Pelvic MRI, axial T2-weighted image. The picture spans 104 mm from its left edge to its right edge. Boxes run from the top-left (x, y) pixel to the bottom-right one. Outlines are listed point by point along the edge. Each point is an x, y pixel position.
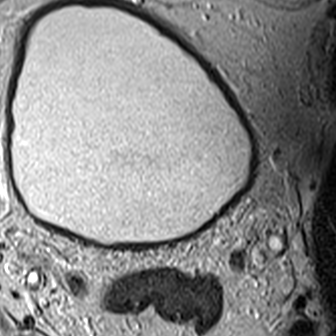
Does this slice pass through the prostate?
This slice does not pass through the prostate. The slice is superior to the prostate base.